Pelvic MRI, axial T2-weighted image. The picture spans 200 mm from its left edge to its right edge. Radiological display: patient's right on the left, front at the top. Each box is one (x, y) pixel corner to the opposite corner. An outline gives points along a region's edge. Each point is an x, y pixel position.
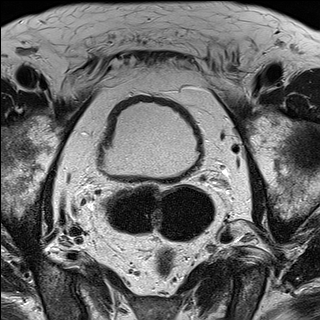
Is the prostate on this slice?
This slice does not pass through the prostate. The slice lies above the base of the gland.